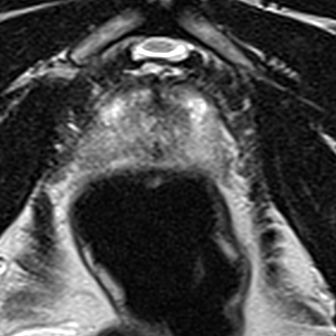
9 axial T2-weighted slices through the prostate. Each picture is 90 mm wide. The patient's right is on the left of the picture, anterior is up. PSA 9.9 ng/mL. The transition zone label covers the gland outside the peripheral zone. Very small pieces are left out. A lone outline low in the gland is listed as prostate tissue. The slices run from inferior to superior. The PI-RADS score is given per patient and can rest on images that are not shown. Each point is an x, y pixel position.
Picture 1, apex. The peripheral zone is at (101, 147).
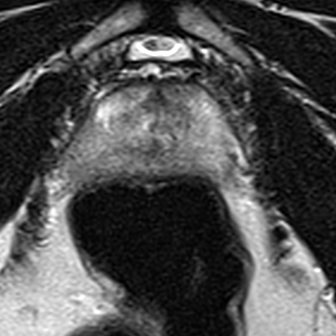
Picture 2, apex. The peripheral zone is at (98, 150).
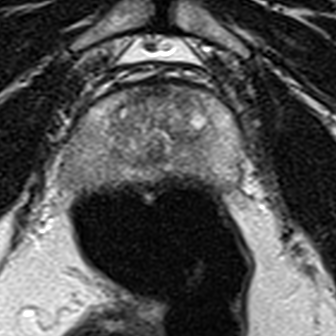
Picture 3, apex. The peripheral zone is at (91, 163).
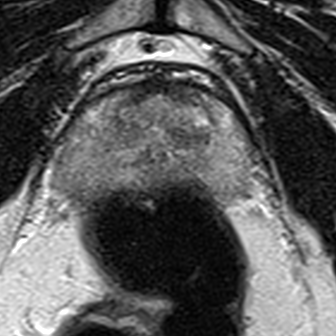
Picture 4, mid-gland. Position of the peripheral zone: (89, 163).
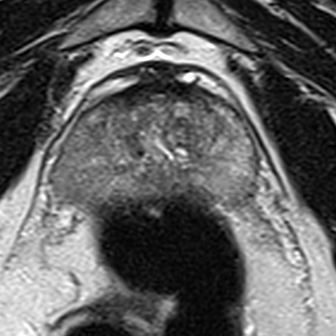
Picture 5, mid-gland. Position of the peripheral zone: (85, 174).
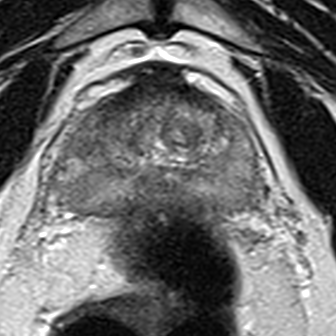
Picture 6, mid-gland. Peripheral zone: (88, 181).
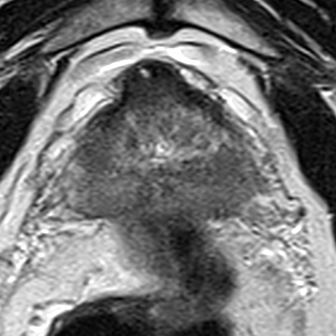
Picture 7, base. Position of the peripheral zone: (221, 182).
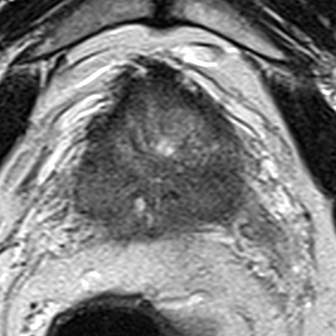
Picture 8, base. Position of the peripheral zone: (120, 201).
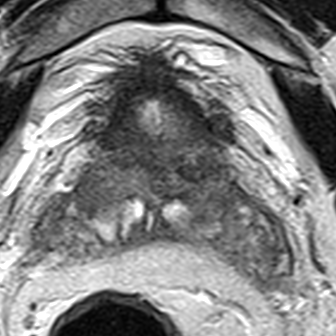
Picture 9, base. The peripheral zone is at (107, 180).
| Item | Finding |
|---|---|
| Gland | 54 x 35 mm (transverse x anteroposterior) at its widest |
| Transition zone | about 40% of the outlined gland |
| PI-RADS | 4 (clinically significant cancer likely) |